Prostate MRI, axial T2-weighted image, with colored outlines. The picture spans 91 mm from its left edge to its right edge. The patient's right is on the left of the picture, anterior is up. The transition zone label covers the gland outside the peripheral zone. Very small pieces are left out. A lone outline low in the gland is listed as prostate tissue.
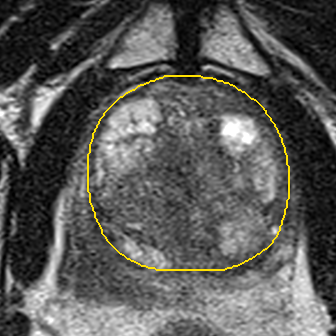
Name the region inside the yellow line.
The transition zone.